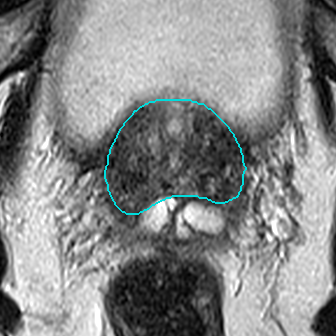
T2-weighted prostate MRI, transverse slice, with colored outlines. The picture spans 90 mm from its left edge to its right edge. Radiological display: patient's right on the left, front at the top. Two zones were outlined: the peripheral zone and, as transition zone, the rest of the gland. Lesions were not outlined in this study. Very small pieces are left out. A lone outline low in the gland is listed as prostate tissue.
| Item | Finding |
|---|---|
| Cyan | transition zone |
The slice passes through the prostate at the base.